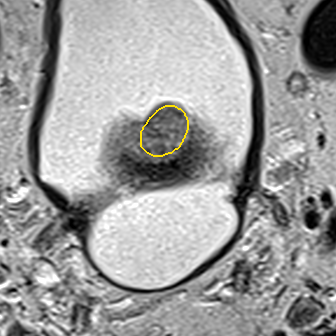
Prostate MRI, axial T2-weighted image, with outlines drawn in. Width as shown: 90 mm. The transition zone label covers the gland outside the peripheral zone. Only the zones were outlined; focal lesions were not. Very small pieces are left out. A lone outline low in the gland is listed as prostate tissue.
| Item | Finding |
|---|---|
| Yellow | transition zone (TZ) |
This slice is at the base.